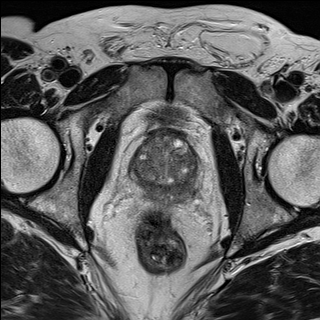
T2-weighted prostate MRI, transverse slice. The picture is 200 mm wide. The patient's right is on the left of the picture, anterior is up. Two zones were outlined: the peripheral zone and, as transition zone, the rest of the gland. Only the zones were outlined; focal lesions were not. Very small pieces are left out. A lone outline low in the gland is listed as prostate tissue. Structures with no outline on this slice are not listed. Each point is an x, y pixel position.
This slice is at the mid-gland. Peripheral zone (PZ): (185, 191). The transition zone (TZ) is at (166, 161). On this slice the prostate is 44 mm wide and 43 mm front to back.